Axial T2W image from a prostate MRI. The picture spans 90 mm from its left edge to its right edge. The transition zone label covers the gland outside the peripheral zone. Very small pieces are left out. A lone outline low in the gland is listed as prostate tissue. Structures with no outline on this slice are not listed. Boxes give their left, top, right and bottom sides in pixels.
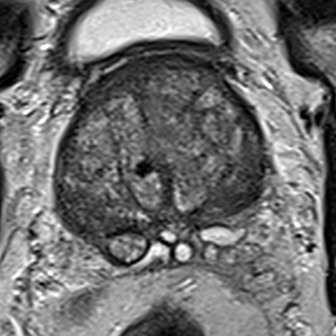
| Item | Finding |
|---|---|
| Transition zone | box left=58, top=57, right=263, bottom=236 |